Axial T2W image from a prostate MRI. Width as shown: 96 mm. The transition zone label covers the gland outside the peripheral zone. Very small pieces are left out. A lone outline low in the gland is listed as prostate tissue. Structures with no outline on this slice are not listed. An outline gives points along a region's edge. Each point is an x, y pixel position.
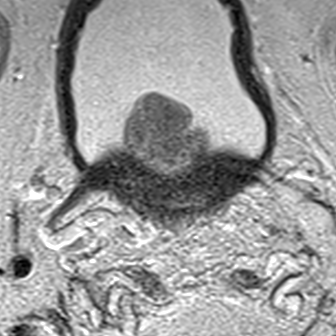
Level: base. Transition zone (TZ): outline (148, 99) (170, 101) (198, 133) (198, 159) (176, 176) (147, 169) (128, 145) (128, 123).